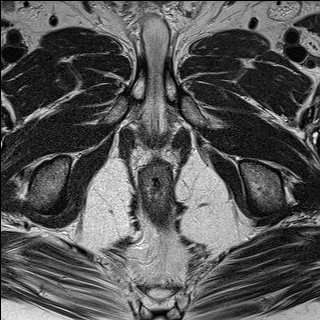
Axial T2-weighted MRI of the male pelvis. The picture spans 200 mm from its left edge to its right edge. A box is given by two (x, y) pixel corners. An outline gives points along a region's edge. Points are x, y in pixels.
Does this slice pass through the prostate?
This slice does not pass through the prostate. The slice lies below the apex of the gland.